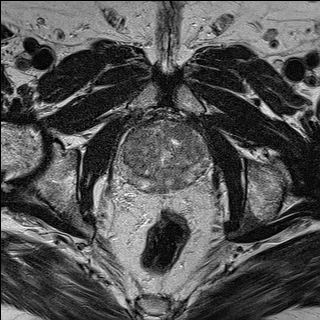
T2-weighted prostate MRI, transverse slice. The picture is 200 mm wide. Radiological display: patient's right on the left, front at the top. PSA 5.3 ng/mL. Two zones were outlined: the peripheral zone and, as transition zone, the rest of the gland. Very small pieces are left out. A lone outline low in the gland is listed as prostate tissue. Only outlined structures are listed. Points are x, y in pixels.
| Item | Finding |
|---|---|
| Peripheral zone (PZ) | (155, 184) |
| Transition zone | (156, 148) |
| Gland size | 57 x 46 mm (transverse x anteroposterior) |
| Transition zone share | about 65% of the gland's area |